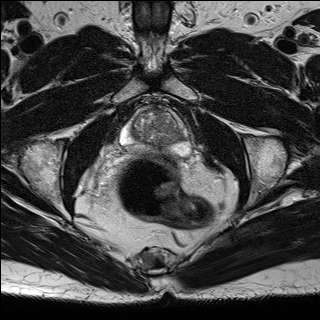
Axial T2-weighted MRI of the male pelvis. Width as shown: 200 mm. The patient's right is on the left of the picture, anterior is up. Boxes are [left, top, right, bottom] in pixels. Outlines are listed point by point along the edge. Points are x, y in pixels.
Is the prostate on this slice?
Yes.
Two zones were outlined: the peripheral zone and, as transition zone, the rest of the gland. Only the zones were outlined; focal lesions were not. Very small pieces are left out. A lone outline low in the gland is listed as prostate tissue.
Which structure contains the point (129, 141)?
The peripheral zone.
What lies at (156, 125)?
The transition zone.